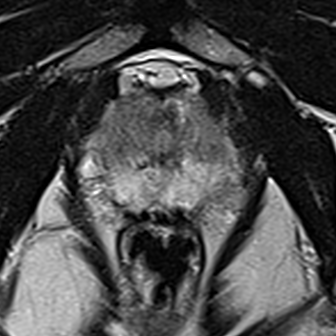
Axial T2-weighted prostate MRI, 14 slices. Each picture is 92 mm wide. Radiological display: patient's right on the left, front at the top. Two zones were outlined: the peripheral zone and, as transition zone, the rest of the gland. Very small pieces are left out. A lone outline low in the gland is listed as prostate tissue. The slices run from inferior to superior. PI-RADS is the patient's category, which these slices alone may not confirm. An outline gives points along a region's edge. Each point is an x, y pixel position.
Picture 1, apex. Position of the peripheral zone: outline (92, 136) (136, 168) (170, 168) (192, 153) (206, 152) (231, 156) (233, 177) (222, 191) (194, 207) (156, 207) (136, 212) (122, 207) (103, 188) (89, 149).
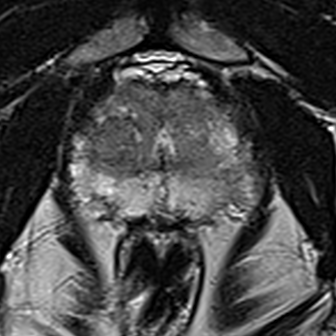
Picture 2, apex. Position of the peripheral zone: outline (237, 134) (244, 148) (239, 188) (202, 220) (123, 220) (82, 191) (83, 151) (101, 171) (122, 177) (145, 167) (186, 172) (214, 157).
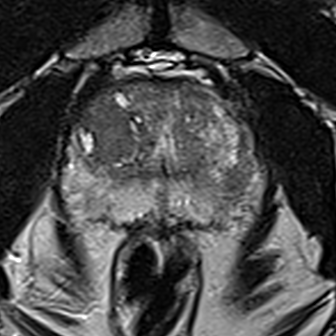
Picture 3, apex. The peripheral zone is at outline (239, 112) (254, 144) (256, 177) (252, 199) (236, 218) (210, 228) (113, 230) (78, 209) (64, 173) (72, 137) (112, 180) (202, 175) (222, 158).
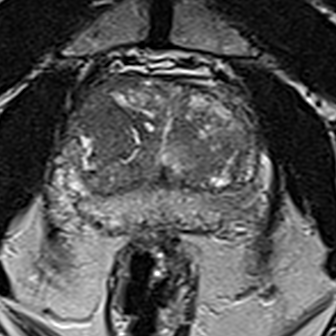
Picture 4, mid-gland. The peripheral zone is at outline (253, 138) (254, 202) (240, 221) (226, 228) (104, 230) (80, 213) (67, 184) (67, 153) (87, 180) (107, 194) (140, 184) (218, 189) (236, 178).
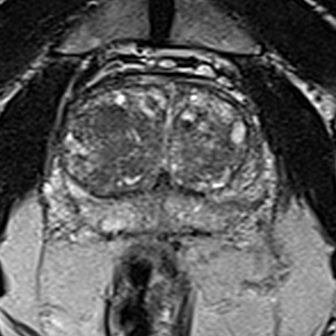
Picture 5, mid-gland. The peripheral zone is at outline (255, 139) (261, 144) (263, 202) (245, 218) (217, 232) (171, 235) (104, 230) (81, 210) (67, 180) (68, 174) (107, 198) (131, 196) (168, 184) (209, 196) (238, 178).
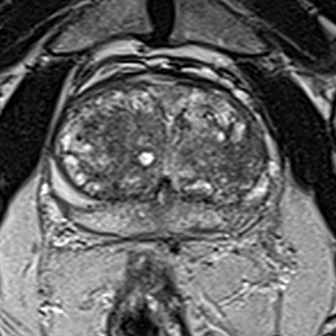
Picture 6, mid-gland. Peripheral zone: outline (53, 159) (66, 178) (102, 198) (183, 194) (235, 200) (256, 183) (269, 163) (268, 192) (246, 219) (226, 230) (111, 237) (79, 228) (55, 204).
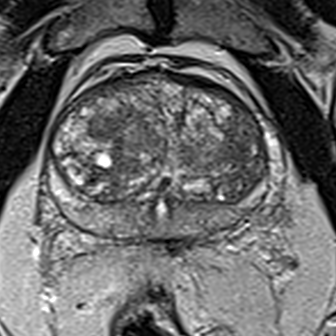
Picture 7, mid-gland. Peripheral zone: outline (48, 158) (57, 164) (69, 188) (80, 196) (116, 203) (149, 196) (231, 203) (243, 198) (267, 174) (267, 180) (254, 211) (227, 225) (182, 237) (115, 237) (85, 232) (71, 222) (53, 197) (46, 177).
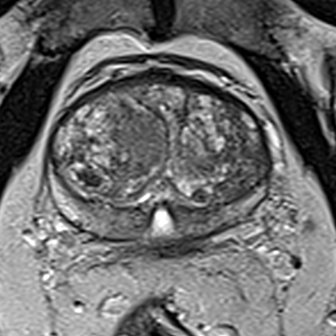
Picture 8, mid-gland. The peripheral zone is at outline (49, 155) (60, 176) (82, 198) (129, 209) (154, 203) (207, 207) (235, 200) (253, 191) (267, 178) (268, 188) (263, 200) (245, 216) (204, 235) (184, 239) (169, 209) (159, 207) (151, 219) (151, 230) (144, 237) (106, 239) (91, 235) (62, 218) (51, 198) (46, 169).
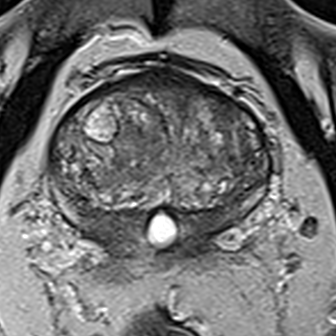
Picture 9, mid-gland. Peripheral zone: outline (54, 173) (77, 198) (126, 212) (146, 207) (209, 210) (241, 198) (255, 189) (266, 175) (270, 178) (261, 200) (251, 212) (226, 230) (210, 235) (199, 246) (182, 246) (176, 222) (163, 209) (158, 209) (149, 218) (147, 242) (140, 252) (120, 255) (103, 248) (64, 217) (55, 202) (51, 178).
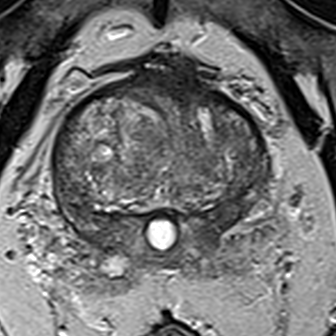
Picture 10, mid-gland. Peripheral zone: right part outline (58, 178) (77, 196) (103, 212) (159, 215) (150, 219) (144, 228) (142, 250) (130, 255) (99, 248) (69, 220) (62, 206); left part outline (265, 163) (268, 179) (249, 209) (209, 242) (197, 248) (181, 248) (176, 222) (166, 215) (198, 214) (227, 205) (258, 179).
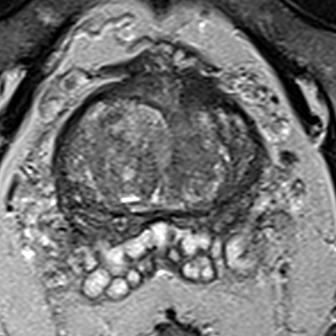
Picture 11, base. Peripheral zone: right part outline (58, 165) (74, 195) (91, 207) (114, 216) (145, 219) (121, 237) (98, 235) (74, 225) (62, 209) (57, 186); left part outline (256, 183) (245, 209) (214, 229) (152, 217) (214, 206) (244, 193).
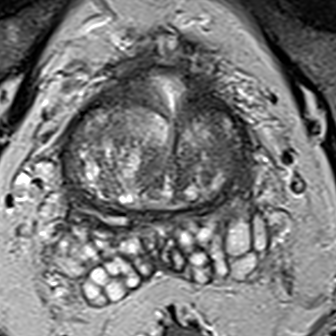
Picture 12, base. The peripheral zone is at outline (239, 172) (238, 191) (224, 205) (199, 216) (175, 216) (153, 223) (129, 223) (100, 212) (76, 196) (71, 185) (77, 182) (98, 205) (119, 212) (174, 212) (196, 207) (218, 196).
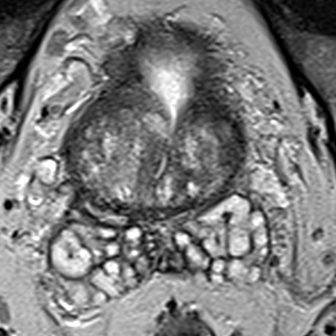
Picture 13, base. The peripheral zone is at outline (113, 207) (126, 212) (172, 212) (174, 210) (182, 210) (162, 221) (147, 221) (145, 219) (135, 219) (124, 216) (118, 212) (113, 212) (111, 208).
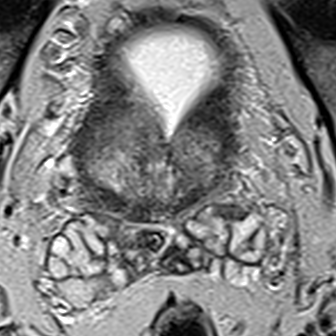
Picture 14, base. Transition zone (TZ): outline (137, 100) (167, 138) (186, 123) (214, 129) (224, 159) (209, 192) (138, 209) (90, 176) (94, 131) (107, 113).
Largest cross-section: about 61 x 46 mm (transverse x anteroposterior). About 75% of the outlined gland is transition zone. PI-RADS category: 2, clinically significant cancer unlikely.